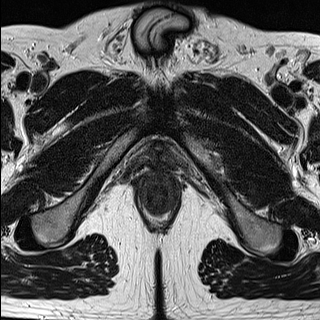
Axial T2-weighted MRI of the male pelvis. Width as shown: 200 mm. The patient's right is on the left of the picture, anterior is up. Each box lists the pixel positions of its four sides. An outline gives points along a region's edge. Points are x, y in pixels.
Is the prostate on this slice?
The prostate is not on this slice. The slice lies below the apex of the gland.